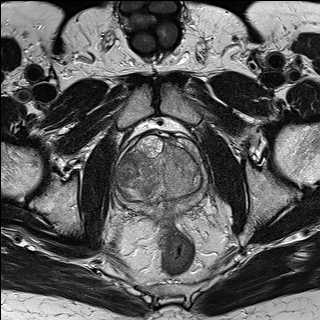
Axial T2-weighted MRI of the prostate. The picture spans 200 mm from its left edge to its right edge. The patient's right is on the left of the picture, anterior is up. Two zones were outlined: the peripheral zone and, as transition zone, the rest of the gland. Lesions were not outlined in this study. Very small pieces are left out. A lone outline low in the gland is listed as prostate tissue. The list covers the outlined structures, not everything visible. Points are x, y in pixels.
The slice passes through the prostate at the mid-gland. Peripheral zone (PZ): (169, 206). The transition zone is at (154, 169). The transition zone makes up about 75% of the gland's cross-section.